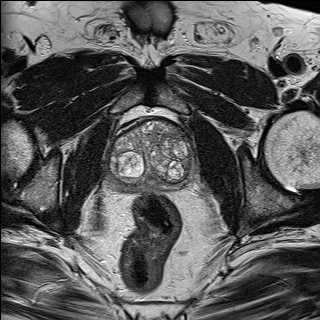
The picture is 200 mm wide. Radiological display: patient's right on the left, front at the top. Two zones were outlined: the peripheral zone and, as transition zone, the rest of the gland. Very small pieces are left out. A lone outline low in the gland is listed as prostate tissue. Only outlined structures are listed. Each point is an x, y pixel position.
Prostate MRI, axial T2-weighted image. Position of the peripheral zone: (152, 184). The transition zone (TZ) is at (158, 149). On this slice the prostate is 54 mm wide and 46 mm front to back. About 85% of the gland's area here is transition zone.